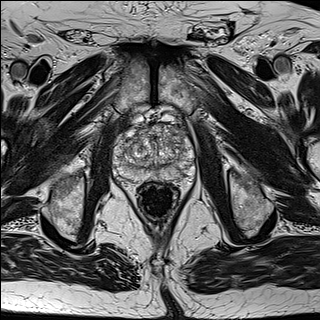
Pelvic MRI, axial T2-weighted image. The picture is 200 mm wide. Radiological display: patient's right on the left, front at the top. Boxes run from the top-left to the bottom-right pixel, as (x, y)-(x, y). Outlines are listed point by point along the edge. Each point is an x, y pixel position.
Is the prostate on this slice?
Yes.
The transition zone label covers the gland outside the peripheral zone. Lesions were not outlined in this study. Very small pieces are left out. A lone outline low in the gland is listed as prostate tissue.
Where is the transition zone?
Box (125, 124)-(182, 168).
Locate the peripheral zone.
Outline (136, 128) (139, 130) (125, 151) (125, 156) (132, 164) (147, 168) (164, 168) (173, 164) (182, 148) (178, 129) (188, 136) (194, 146) (192, 168) (184, 176) (171, 182) (135, 182) (118, 175) (113, 167) (115, 145) (125, 132).